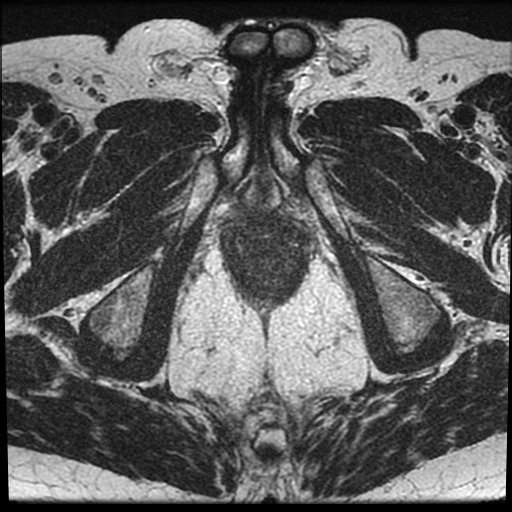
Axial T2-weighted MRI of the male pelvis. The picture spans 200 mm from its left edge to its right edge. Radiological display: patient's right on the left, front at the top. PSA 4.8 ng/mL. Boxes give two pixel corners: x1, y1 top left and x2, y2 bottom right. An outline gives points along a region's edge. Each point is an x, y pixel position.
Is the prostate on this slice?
The prostate is not on this slice. The slice lies below the apex of the gland.